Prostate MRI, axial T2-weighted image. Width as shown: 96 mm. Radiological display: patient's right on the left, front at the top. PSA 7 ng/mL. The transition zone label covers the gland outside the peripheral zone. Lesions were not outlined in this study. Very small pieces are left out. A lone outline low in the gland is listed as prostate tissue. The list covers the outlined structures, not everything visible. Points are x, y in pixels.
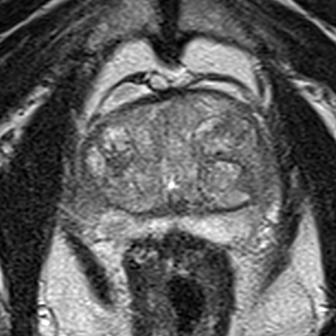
Findings: The peripheral zone (PZ) is at (97, 208). Position of the transition zone (TZ): (197, 154). On this slice the prostate is 58 mm wide and 41 mm front to back. About 80% of the gland's area here is transition zone.